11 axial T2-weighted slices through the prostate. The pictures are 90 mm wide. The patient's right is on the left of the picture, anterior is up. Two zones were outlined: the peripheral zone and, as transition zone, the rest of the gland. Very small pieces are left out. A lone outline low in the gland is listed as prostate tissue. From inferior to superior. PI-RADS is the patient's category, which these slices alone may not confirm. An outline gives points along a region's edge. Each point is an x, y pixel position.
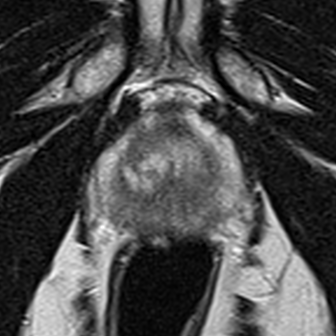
Picture 1, mid-gland. The peripheral zone (PZ) is at outline (185, 121) (210, 123) (232, 145) (241, 166) (241, 192) (236, 204) (221, 219) (180, 235) (155, 235) (122, 225) (99, 202) (94, 190) (94, 173) (106, 149) (125, 135) (135, 133) (120, 153) (115, 179) (120, 192) (132, 204) (160, 211) (177, 209) (200, 200) (208, 192) (215, 175) (213, 150) (193, 130) (179, 125).
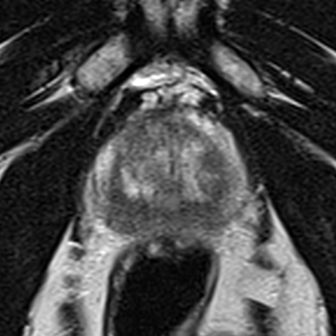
Picture 2, mid-gland. Peripheral zone (PZ): outline (202, 118) (224, 128) (243, 151) (248, 190) (241, 209) (211, 232) (189, 237) (146, 237) (115, 223) (99, 204) (92, 177) (103, 148) (117, 137) (120, 141) (113, 164) (113, 185) (122, 205) (138, 219) (188, 221) (215, 206) (227, 180) (227, 160) (215, 136) (199, 122).
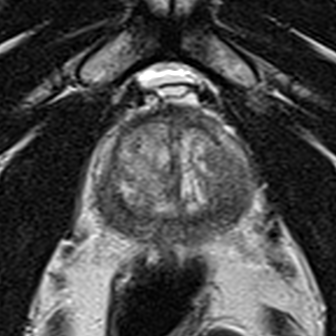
Picture 3, mid-gland. Peripheral zone (PZ): outline (206, 118) (217, 121) (246, 155) (248, 199) (243, 209) (225, 225) (199, 237) (141, 237) (115, 223) (101, 206) (96, 188) (99, 156) (113, 134) (120, 139) (113, 159) (113, 187) (120, 203) (140, 221) (186, 223) (203, 218) (218, 205) (227, 182) (227, 157) (218, 137) (204, 123).
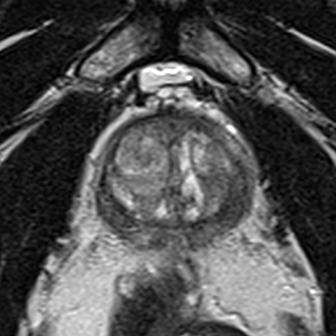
Picture 4, mid-gland. Peripheral zone (PZ): outline (211, 122) (217, 123) (239, 145) (248, 166) (246, 201) (227, 223) (201, 235) (146, 237) (125, 228) (111, 216) (101, 199) (99, 186) (103, 151) (112, 140) (113, 152) (108, 162) (110, 192) (118, 206) (131, 219) (146, 226) (201, 226) (214, 219) (227, 203) (232, 182) (229, 176) (229, 152).
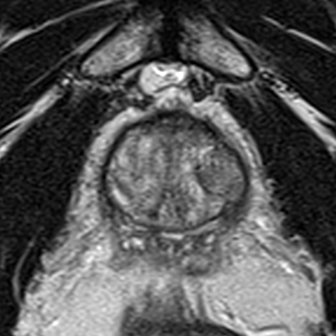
Picture 5. Position of the transition zone (TZ): outline (167, 109) (218, 121) (248, 160) (243, 205) (183, 235) (134, 228) (101, 186) (104, 151) (119, 128).
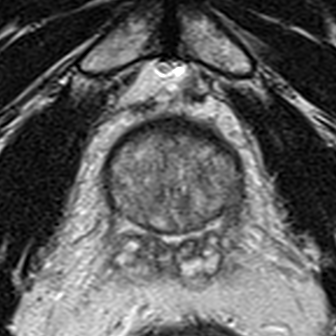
Picture 6. Transition zone (TZ): outline (164, 116) (214, 126) (243, 161) (234, 207) (176, 235) (133, 223) (106, 190) (118, 137).
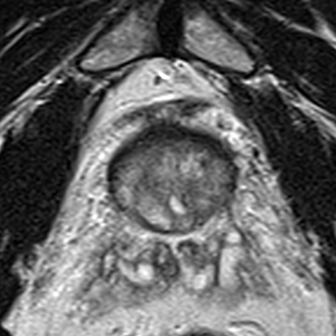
Picture 7. Position of the transition zone (TZ): outline (162, 123) (219, 138) (236, 166) (226, 206) (187, 232) (140, 225) (108, 179) (116, 150).
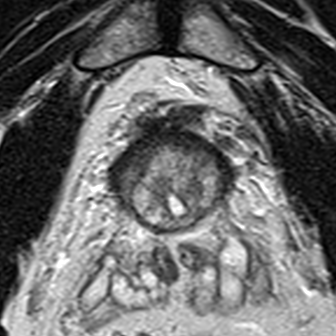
Picture 8. Position of the transition zone (TZ): outline (160, 128) (211, 143) (229, 170) (214, 212) (184, 230) (137, 220) (115, 186) (120, 153).
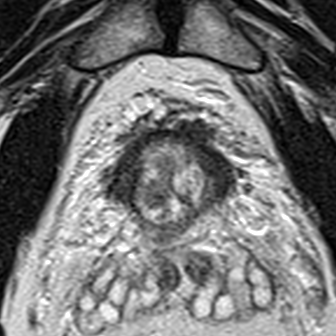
Picture 9, base. Transition zone (TZ): outline (160, 130) (199, 143) (217, 170) (205, 210) (180, 225) (140, 217) (120, 185) (135, 141).
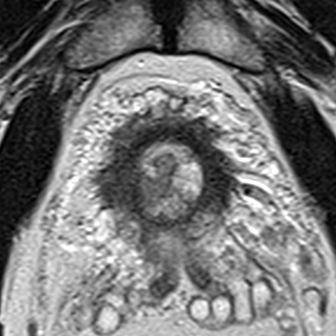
Picture 10, base. Position of the transition zone (TZ): outline (163, 136) (188, 143) (207, 175) (198, 207) (179, 220) (145, 215) (130, 188) (137, 147).
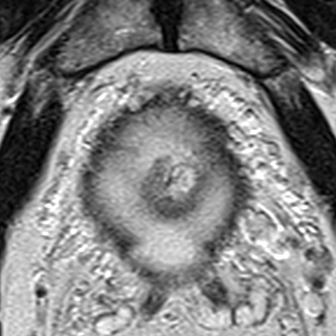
Picture 11, base. Transition zone (TZ): outline (167, 163) (185, 163) (194, 172) (192, 195) (178, 210) (162, 207) (152, 195) (153, 179).
Largest cross-section: about 41 x 35 mm (transverse x anteroposterior). The transition zone accounts for about 85% of the outlined gland volume. PI-RADS 2: clinically significant cancer unlikely.